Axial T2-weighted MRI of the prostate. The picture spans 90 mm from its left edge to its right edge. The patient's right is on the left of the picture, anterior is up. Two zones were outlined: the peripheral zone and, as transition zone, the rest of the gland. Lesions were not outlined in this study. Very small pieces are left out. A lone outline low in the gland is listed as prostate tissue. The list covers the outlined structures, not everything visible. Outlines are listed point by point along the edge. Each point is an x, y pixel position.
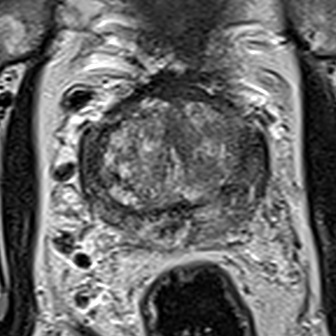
Position of the peripheral zone (PZ): outline (222, 102) (242, 116) (266, 145) (268, 183) (256, 205) (216, 235) (190, 247) (165, 247) (115, 228) (94, 203) (84, 181) (86, 140) (93, 129) (121, 112) (98, 141) (98, 185) (103, 194) (127, 214) (161, 219) (213, 202) (233, 180) (240, 156) (240, 134). The transition zone is at outline (159, 79) (215, 93) (242, 133) (242, 157) (215, 204) (144, 221) (98, 191) (96, 139). About 65% of the gland's area here is transition zone.